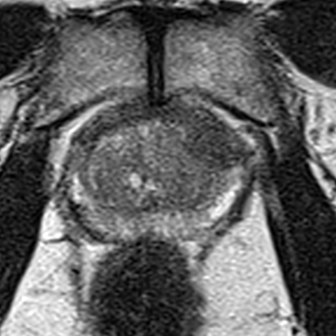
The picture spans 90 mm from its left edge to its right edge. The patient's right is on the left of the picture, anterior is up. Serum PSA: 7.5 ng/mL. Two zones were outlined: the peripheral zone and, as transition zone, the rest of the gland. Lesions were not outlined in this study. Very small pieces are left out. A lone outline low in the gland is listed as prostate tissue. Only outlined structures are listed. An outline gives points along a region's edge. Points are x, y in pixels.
Prostate MRI, axial T2-weighted image. Level: mid-gland. The peripheral zone (PZ) is at outline 240,163 241,185 227,210 208,227 187,234 147,232 129,237 99,234 76,216 68,192 71,165 85,186 109,206 126,211 173,209 200,199. Transition zone: outline 144,105 212,121 240,149 239,167 187,207 125,212 99,203 72,166 77,146 102,119. The transition zone makes up about 70% of the gland's cross-section. The peripheral zone has higher T2 signal than the transition zone.